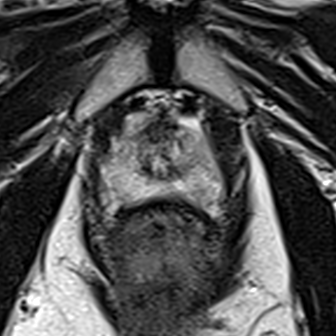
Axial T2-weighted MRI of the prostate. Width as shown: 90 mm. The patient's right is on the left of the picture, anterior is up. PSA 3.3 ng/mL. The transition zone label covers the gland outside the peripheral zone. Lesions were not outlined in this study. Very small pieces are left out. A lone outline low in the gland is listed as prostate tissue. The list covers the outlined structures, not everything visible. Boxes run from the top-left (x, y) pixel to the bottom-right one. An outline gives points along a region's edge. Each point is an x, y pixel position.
{"level": "apex", "peripheral zone": "outline 179,122 196,127 210,143 218,162 212,189 200,196 158,194 139,202 118,199 103,180 103,159 114,141 147,123 136,148 138,167 153,179 175,178 184,169 189,153 189,142", "transition zone (TZ)": "box (135, 122) to (189, 180)", "gland size": "31 x 21 mm (transverse x anteroposterior)", "peripheral zone signal": "hyperintense to the transition zone"}